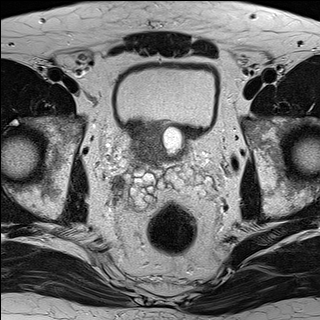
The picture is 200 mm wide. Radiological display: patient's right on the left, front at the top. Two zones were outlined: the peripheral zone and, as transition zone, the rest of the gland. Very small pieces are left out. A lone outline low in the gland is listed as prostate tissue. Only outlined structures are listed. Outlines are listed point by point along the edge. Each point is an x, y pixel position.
Findings: Axial T2W image from a prostate MRI. The slice passes through the prostate at the base. Position of the transition zone: outline (154, 120) (174, 123) (183, 131) (186, 147) (178, 157) (156, 164) (143, 158) (135, 149) (135, 129).